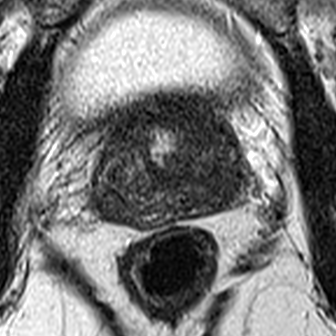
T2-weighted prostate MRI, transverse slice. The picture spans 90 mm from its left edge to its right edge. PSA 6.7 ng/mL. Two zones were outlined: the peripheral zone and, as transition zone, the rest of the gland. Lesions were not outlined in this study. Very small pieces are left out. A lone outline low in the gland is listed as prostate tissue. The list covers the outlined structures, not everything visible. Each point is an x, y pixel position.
- This slice is at the base.
- Position of the transition zone: (160, 166).